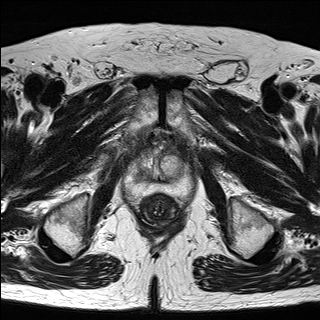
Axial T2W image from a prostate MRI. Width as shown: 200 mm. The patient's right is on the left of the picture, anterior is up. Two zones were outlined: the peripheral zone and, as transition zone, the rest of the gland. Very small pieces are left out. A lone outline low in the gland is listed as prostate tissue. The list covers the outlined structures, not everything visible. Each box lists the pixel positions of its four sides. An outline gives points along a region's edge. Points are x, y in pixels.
Findings: The slice passes through the prostate at the apex. The peripheral zone (PZ) is at outline (140, 155) (138, 162) (142, 172) (147, 177) (158, 181) (165, 181) (175, 177) (181, 167) (179, 156) (185, 159) (194, 173) (194, 184) (190, 192) (181, 197) (168, 196) (161, 193) (155, 193) (148, 197) (136, 197) (128, 193) (123, 184) (123, 175) (128, 165). Position of the transition zone (TZ): box left=138, top=146, right=181, bottom=181.